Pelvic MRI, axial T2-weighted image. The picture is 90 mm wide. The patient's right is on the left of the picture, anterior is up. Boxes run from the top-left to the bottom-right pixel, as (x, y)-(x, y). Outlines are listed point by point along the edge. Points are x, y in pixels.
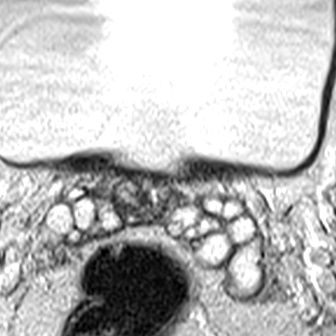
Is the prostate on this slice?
No. The slice lies above the base of the gland.